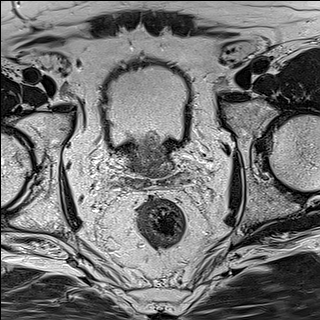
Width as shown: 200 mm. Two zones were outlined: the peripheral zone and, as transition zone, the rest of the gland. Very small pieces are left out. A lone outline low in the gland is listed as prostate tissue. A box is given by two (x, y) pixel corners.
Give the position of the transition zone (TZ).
Box (133, 133)-(171, 176).
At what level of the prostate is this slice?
Base.
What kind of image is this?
Prostate MRI, axial T2-weighted image.